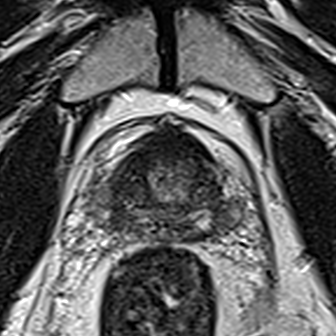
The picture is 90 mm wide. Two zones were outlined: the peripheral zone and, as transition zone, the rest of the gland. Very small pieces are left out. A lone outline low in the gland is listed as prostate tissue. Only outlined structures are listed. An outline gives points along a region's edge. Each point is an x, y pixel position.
Findings: Prostate MRI, axial T2-weighted image. The peripheral zone is at outline 128,156 129,164 112,188 121,200 162,212 187,212 205,205 220,189 209,157 234,187 243,205 241,218 226,235 194,244 141,244 107,233 87,213 87,196 92,186. Position of the transition zone (TZ): outline 148,135 180,135 198,144 220,182 215,200 188,212 161,212 120,200 113,184 131,160 127,154. The gland measures 42 mm transverse by 29 mm anteroposterior on this slice. The peripheral zone is hyperintense to the transition zone.